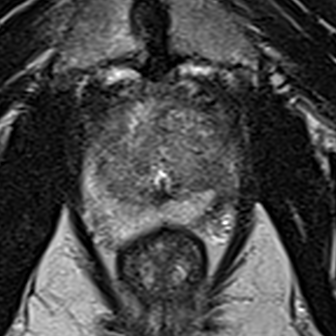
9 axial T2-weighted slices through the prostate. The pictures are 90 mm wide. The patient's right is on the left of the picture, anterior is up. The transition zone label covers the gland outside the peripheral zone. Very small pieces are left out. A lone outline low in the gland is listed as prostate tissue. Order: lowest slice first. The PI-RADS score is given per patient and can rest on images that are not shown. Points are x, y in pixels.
Picture 1, apex. Transition zone (TZ): (152, 144).
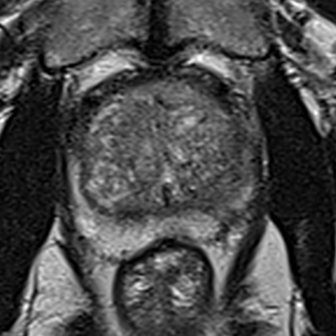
Picture 2, apex. Position of the transition zone (TZ): (156, 145).
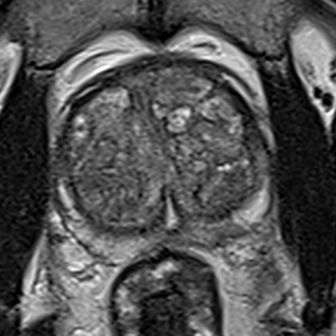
Picture 3, mid-gland. Position of the transition zone (TZ): (158, 139).
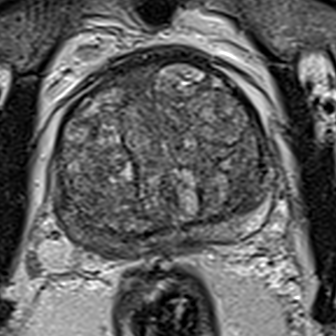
Picture 4, mid-gland. Position of the transition zone (TZ): (165, 141).
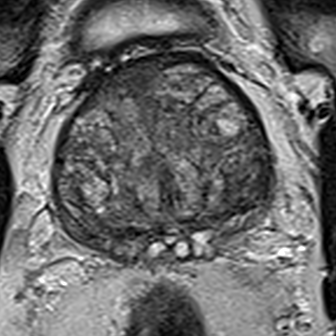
Picture 5. The transition zone (TZ) is at (164, 148).
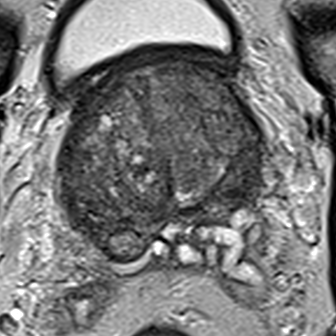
Picture 6. Transition zone (TZ): (162, 140).
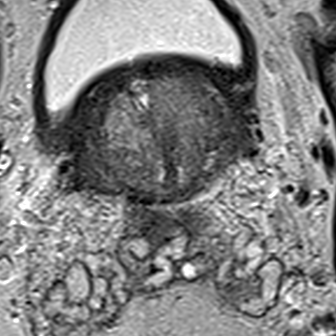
Picture 7. Position of the transition zone (TZ): (162, 133).
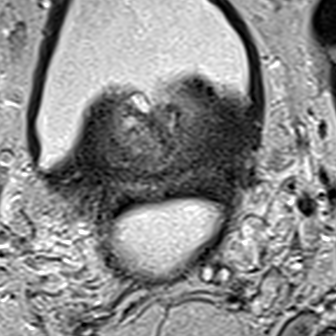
Picture 8, base. The transition zone (TZ) is at (153, 134).
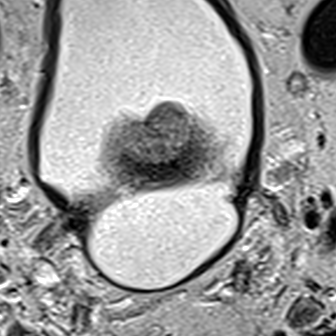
Picture 9, base. The transition zone (TZ) is at (164, 132).
Summary: Largest cross-section: about 59 x 54 mm (transverse x anteroposterior). The transition zone accounts for about 85% of the outlined gland volume. PI-RADS 2: clinically significant cancer unlikely.